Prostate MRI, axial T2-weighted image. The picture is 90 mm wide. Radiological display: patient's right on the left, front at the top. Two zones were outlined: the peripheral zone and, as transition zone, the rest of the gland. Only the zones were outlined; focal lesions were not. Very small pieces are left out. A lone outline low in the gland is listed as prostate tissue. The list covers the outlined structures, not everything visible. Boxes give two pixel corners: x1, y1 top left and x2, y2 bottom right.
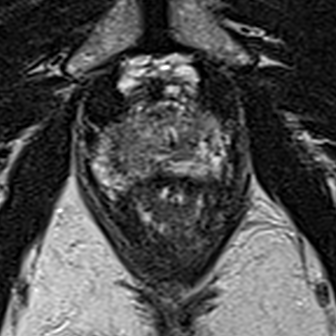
- This slice is at the apex.
- Outlined prostate tissue: box x1=95 y1=98 x2=233 y2=195.